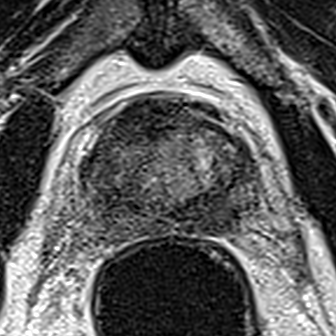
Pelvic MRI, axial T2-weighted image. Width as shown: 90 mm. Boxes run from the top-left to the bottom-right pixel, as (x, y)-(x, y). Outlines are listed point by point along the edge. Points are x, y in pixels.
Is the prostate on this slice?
Yes.
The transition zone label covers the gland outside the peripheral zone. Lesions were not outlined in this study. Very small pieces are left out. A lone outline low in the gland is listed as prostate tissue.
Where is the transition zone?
Outline (143, 107) (181, 107) (235, 140) (211, 196) (177, 211) (141, 209) (85, 169) (109, 129).
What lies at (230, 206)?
The peripheral zone.